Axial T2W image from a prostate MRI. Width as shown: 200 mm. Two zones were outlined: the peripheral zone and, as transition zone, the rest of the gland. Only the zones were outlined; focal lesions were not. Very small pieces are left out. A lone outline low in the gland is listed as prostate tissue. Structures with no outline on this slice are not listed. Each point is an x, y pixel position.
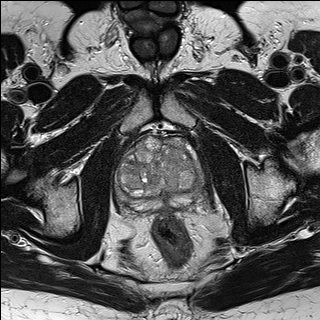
{"level": "mid-gland", "peripheral zone": "(174, 200)", "transition zone (TZ)": "(152, 168)"}